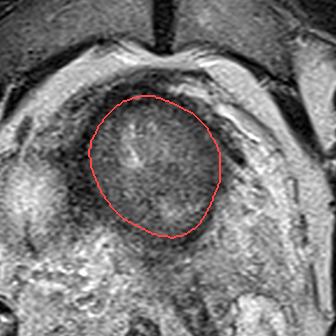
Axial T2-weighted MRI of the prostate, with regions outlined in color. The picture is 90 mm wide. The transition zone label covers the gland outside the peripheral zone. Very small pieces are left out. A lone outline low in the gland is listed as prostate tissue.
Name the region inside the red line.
The transition zone.
Level: base.